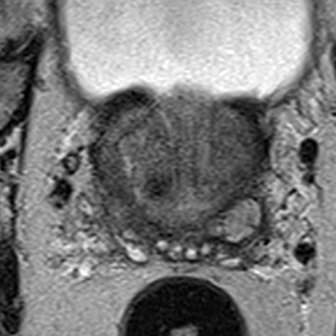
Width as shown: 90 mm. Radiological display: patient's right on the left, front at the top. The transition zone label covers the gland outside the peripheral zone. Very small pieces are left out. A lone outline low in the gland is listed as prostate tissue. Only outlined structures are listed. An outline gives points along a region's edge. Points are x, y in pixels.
Findings: Axial T2-weighted MRI of the prostate. Position of the transition zone (TZ): outline (184, 100) (243, 110) (261, 139) (261, 217) (241, 244) (146, 237) (101, 195) (90, 160) (103, 128) (133, 109).